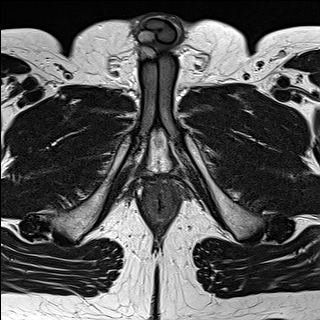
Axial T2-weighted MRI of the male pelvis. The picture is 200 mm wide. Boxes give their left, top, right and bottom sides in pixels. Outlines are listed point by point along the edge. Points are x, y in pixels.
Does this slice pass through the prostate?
This slice does not pass through the prostate. The slice lies below the apex of the gland.